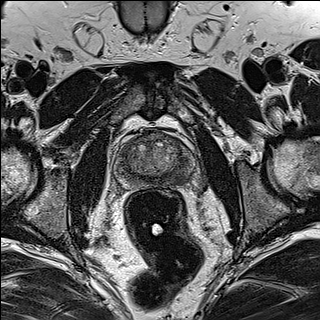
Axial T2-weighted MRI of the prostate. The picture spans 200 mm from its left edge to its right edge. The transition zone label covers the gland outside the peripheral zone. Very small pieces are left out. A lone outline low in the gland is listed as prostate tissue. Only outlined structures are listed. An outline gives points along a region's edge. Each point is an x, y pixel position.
The slice passes through the prostate at the mid-gland. Position of the peripheral zone (PZ): outline 155,132 179,140 192,152 196,168 191,180 182,186 137,190 123,187 114,178 120,154 136,137, except outline 153,138 176,142 180,151 178,164 160,176 137,176 128,167 125,154 133,144. Transition zone (TZ): outline 153,138 176,142 180,151 178,164 160,176 137,176 128,167 125,154 133,144. The gland measures 51 mm transverse by 36 mm anteroposterior on this slice.